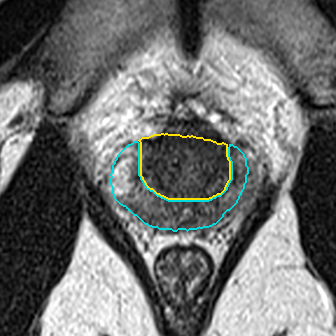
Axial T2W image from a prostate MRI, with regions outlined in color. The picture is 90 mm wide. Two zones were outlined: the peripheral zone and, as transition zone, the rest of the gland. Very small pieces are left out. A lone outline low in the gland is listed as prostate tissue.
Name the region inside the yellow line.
The transition zone (TZ).
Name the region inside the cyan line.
The peripheral zone (PZ).
The peripheral zone has higher T2 signal than the transition zone.